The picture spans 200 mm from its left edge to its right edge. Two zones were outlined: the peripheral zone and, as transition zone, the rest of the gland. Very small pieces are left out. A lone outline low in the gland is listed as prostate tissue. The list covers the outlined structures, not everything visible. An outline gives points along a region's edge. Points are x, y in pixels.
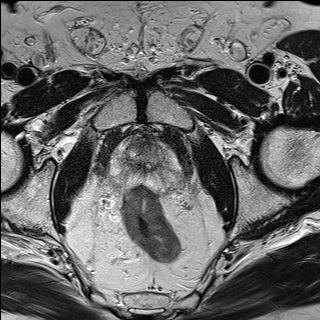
- Axial T2-weighted MRI of the prostate.
- Peripheral zone (PZ): outline 136,133 156,136 178,154 181,178 170,190 124,188 113,177 114,148, leaving out outline 138,140 152,141 161,148 162,158 155,167 143,168 128,159 127,148.
- Position of the transition zone: outline 138,140 152,141 161,148 162,158 155,167 143,168 128,159 127,148.
- The peripheral zone is hyperintense to the transition zone.